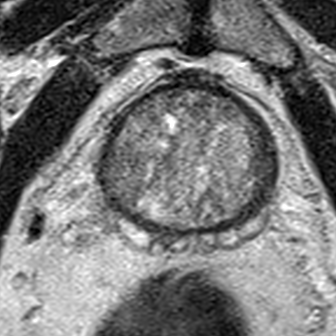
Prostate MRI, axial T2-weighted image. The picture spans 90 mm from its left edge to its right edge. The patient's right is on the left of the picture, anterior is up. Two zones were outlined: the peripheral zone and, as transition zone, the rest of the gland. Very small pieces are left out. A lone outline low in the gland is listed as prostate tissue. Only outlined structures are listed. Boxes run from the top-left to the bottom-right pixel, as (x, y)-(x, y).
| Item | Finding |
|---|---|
| Transition zone (TZ) | box (101, 83)-(271, 230) |